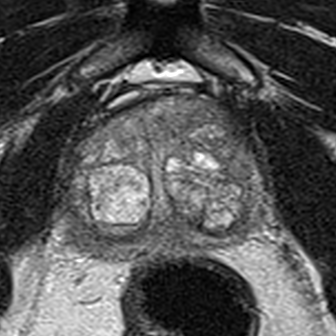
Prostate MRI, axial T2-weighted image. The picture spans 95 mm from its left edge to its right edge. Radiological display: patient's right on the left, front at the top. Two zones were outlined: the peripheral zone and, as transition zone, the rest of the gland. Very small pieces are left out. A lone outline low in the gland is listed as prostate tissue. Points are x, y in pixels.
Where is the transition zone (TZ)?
(181, 163).
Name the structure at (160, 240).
The peripheral zone (PZ).